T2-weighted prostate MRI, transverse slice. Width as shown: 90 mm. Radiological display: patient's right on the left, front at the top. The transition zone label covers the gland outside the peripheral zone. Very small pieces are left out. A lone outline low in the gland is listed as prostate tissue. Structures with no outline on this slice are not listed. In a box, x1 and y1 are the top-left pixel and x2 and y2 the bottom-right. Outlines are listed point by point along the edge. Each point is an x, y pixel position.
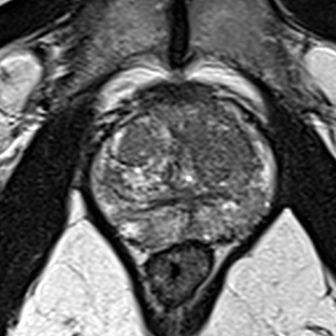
The peripheral zone (PZ) is at outline 225,107 238,111 271,149 276,187 266,213 247,230 221,239 182,239 145,246 120,237 101,218 91,196 89,168 100,142 114,130 108,163 110,179 132,204 148,208 166,202 230,199 245,189 255,165 255,152. Position of the transition zone (TZ): box x1=108 y1=99 x2=255 y2=208. On this slice the prostate is 50 mm wide and 39 mm front to back. The transition zone makes up about 60% of the gland's cross-section.